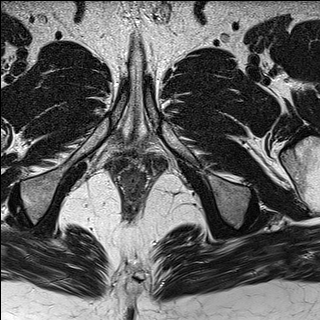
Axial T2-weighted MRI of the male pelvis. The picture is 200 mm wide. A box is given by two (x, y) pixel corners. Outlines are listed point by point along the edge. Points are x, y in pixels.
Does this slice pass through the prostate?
No. The slice is inferior to the prostate apex.